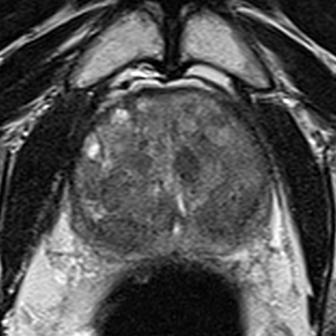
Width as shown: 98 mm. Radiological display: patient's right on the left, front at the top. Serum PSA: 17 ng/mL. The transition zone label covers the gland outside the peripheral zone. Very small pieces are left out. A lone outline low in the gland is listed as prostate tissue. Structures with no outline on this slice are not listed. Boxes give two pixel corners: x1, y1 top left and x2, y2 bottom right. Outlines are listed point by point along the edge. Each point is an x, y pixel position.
- T2-weighted prostate MRI, transverse slice.
- The peripheral zone is at outline 268,200 271,208 260,229 240,245 215,254 202,251 176,251 139,262 116,260 96,251 86,241 77,225 77,215 81,215 93,230 117,245 144,245 179,232 233,234 249,226.
- Transition zone: box x1=72 y1=88 x2=275 y2=245.